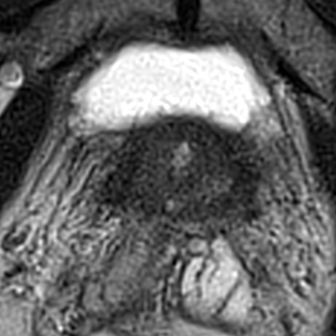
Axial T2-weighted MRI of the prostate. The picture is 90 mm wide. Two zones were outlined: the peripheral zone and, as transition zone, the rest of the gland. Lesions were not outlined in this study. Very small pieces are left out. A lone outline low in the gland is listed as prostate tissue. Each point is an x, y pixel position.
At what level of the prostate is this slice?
Base.
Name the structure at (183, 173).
The transition zone.